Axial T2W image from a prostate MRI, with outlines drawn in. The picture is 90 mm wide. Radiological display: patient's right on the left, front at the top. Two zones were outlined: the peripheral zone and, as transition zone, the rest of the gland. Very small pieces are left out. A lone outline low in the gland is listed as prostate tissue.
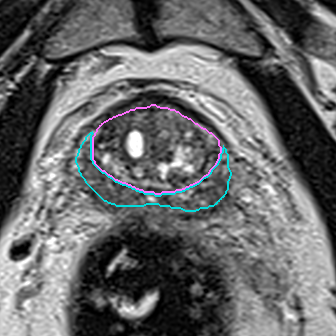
The cyan line outlines the peripheral zone. The magenta line outlines the transition zone.